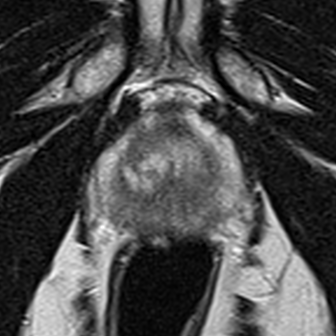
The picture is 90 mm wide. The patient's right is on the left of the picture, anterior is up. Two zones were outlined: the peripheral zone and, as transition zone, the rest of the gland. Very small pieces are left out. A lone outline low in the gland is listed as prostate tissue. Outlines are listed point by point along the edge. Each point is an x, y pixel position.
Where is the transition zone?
Outline 160,123 195,128 215,149 215,183 187,209 136,209 113,180 124,143.
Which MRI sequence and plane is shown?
Prostate MRI, axial T2-weighted image.
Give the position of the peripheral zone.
Outline 185,121 210,123 232,145 241,166 241,192 236,204 221,219 180,235 155,235 122,225 99,202 94,190 94,173 106,149 125,135 135,133 120,153 115,179 120,192 132,204 160,211 177,209 200,200 208,192 215,175 213,150 193,130 179,125.